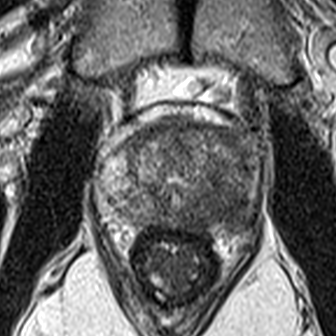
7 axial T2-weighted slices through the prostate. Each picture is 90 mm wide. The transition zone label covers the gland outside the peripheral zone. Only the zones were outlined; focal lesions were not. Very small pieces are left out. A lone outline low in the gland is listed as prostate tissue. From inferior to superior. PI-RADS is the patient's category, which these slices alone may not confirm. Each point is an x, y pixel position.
Picture 1, apex. The peripheral zone is at (119, 193).
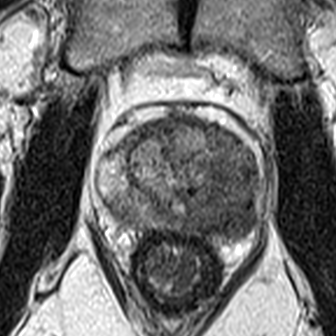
Picture 2, mid-gland. Position of the peripheral zone: (227, 213).
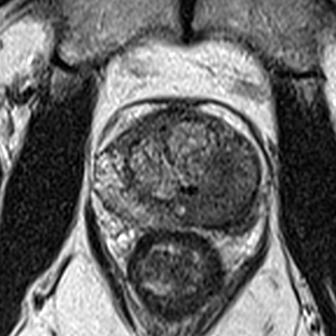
Picture 3, mid-gland. Position of the peripheral zone: (228, 198).
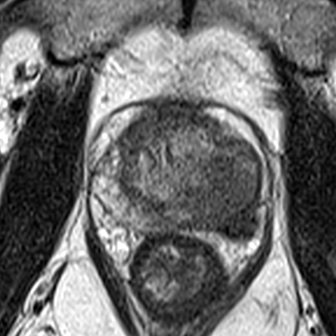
Picture 4, mid-gland. Position of the peripheral zone: (230, 206).
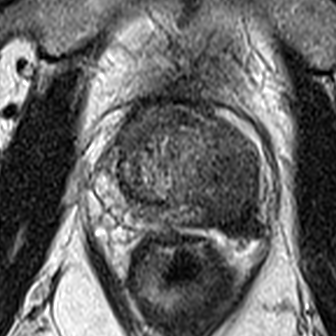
Picture 5, mid-gland. Position of the peripheral zone: (225, 203).
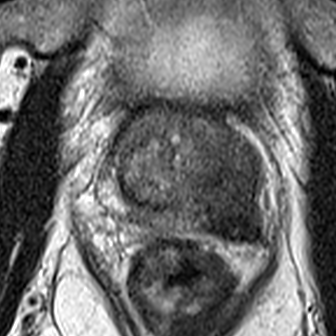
Picture 6. Position of the peripheral zone: (230, 211).
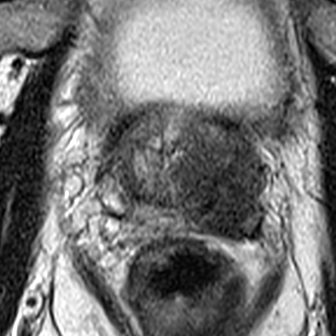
Picture 7. The peripheral zone is at (233, 211).
{"gland": "44 x 33 mm (transverse x anteroposterior) at its widest", "transition zone": "about 50% of the outlined gland", "peripheral zone": "about 50% of the outlined gland", "PI-RADS": "5 (clinically significant cancer highly likely)"}